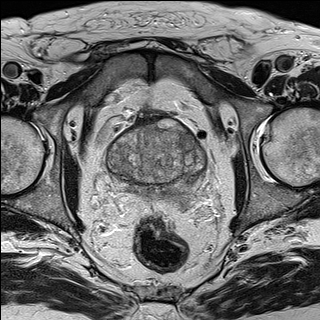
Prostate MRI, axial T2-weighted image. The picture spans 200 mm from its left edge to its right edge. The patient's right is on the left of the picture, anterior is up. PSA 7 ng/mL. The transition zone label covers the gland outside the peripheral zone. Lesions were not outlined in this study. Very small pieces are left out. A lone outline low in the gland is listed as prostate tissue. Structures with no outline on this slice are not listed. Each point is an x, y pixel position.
- This slice is at the mid-gland.
- Peripheral zone (PZ): (192, 178).
- The transition zone is at (163, 151).
- The gland measures 61 mm transverse by 46 mm anteroposterior on this slice.